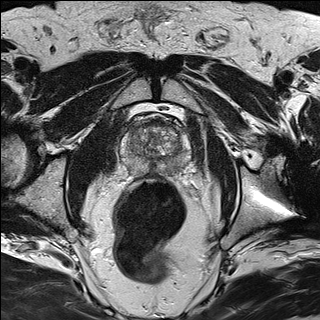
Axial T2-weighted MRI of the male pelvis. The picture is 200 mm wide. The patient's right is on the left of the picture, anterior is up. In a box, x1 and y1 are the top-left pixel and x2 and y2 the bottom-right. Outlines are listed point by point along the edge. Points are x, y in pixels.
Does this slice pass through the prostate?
Yes.
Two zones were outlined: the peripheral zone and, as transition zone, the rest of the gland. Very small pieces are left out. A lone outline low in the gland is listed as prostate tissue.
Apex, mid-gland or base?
Mid-gland.
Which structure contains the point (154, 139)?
The transition zone (TZ).
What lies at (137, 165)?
The peripheral zone (PZ).